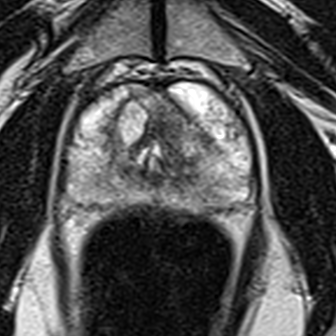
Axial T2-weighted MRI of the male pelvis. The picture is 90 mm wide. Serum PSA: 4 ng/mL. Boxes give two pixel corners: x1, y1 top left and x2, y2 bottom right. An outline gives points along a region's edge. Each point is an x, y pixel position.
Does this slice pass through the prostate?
Yes.
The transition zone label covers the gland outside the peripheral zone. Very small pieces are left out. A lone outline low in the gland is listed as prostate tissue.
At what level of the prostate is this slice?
Mid-gland.
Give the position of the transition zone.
(151, 142).
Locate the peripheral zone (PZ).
(223, 181).